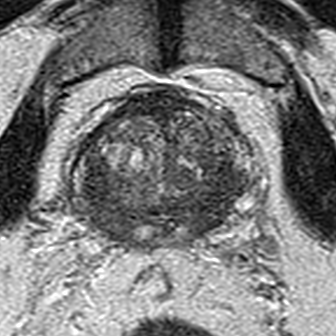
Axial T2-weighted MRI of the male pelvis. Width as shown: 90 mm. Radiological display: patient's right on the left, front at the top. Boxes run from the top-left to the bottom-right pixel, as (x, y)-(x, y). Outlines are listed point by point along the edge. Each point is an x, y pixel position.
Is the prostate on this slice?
Yes.
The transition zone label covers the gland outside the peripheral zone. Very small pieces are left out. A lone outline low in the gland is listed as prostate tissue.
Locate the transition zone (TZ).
Box (89, 104)-(232, 214).
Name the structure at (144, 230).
The peripheral zone (PZ).